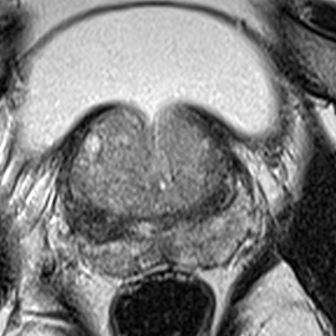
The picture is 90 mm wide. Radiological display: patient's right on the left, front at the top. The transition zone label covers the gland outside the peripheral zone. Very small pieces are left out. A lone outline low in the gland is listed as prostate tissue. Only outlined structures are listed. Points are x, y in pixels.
{"study": "T2-weighted prostate MRI, transverse slice", "peripheral zone": "(206, 238)", "transition zone (TZ)": "(123, 171)", "gland size": "51 x 45 mm (transverse x anteroposterior)"}